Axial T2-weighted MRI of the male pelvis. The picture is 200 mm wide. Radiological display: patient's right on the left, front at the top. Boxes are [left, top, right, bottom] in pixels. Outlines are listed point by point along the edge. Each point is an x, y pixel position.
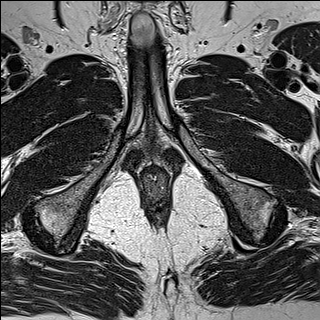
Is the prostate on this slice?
This slice does not pass through the prostate. The slice lies below the apex of the gland.